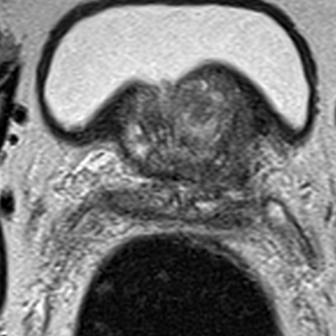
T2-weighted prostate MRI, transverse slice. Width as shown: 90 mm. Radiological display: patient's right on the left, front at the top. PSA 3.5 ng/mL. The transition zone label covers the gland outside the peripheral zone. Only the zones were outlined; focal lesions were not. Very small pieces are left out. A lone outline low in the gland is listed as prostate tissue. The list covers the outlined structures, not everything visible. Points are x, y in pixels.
Findings: Position of the transition zone (TZ): (174, 133).